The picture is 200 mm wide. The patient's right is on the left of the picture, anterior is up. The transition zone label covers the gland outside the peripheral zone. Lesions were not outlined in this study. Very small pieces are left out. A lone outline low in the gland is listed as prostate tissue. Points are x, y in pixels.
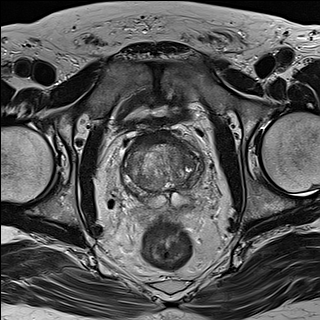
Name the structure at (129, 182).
The peripheral zone.
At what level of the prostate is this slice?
Mid-gland.
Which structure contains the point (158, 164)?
The transition zone (TZ).
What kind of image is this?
T2-weighted prostate MRI, transverse slice.